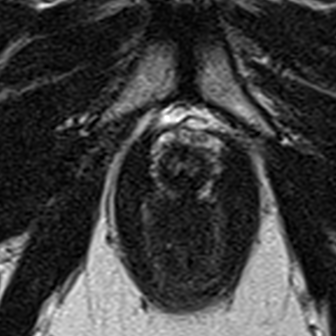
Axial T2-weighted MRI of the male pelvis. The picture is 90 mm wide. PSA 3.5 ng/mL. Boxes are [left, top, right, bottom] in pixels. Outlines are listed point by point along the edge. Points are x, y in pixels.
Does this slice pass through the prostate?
No. The slice lies below the apex of the gland.